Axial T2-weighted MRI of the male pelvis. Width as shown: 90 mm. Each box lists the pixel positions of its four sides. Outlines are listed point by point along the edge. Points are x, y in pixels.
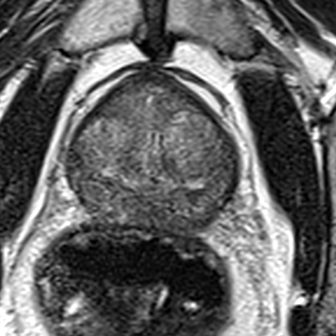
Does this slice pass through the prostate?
Yes.
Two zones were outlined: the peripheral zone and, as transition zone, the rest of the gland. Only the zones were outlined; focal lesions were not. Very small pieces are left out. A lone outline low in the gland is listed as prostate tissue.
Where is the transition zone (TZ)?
(146, 133).
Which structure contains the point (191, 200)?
The peripheral zone (PZ).